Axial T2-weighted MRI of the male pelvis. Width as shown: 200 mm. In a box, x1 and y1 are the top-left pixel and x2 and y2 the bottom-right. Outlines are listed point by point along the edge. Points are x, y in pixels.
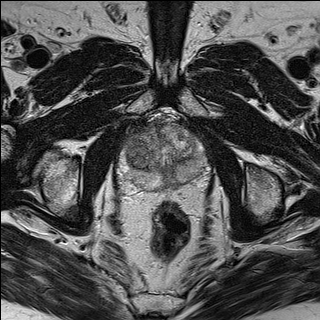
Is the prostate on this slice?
Yes.
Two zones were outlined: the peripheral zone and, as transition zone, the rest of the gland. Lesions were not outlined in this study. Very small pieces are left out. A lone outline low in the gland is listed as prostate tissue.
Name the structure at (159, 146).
The transition zone (TZ).
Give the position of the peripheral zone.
Outline 198,139 207,151 206,166 198,176 180,186 167,190 144,189 133,183 122,169 121,153 126,147 130,161 137,168 157,170 189,159 196,151.